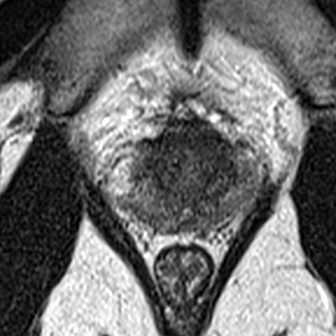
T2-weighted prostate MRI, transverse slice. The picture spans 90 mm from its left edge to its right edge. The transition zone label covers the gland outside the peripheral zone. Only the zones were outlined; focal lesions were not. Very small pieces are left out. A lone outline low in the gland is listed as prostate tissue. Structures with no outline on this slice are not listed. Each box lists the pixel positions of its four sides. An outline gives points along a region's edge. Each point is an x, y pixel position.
Position of the peripheral zone: outline (134, 141) (140, 143) (142, 179) (148, 188) (169, 200) (208, 200) (220, 195) (231, 179) (228, 147) (237, 146) (249, 167) (238, 203) (209, 228) (173, 232) (145, 225) (114, 199) (110, 185) (117, 155). Transition zone: box left=138, top=133, right=231, bottom=200. The peripheral zone is hyperintense to the transition zone.